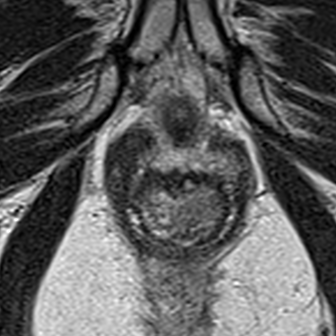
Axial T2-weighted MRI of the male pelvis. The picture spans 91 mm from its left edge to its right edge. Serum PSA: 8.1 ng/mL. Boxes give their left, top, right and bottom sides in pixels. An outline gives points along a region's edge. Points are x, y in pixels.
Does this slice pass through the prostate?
No. The slice lies below the apex of the gland.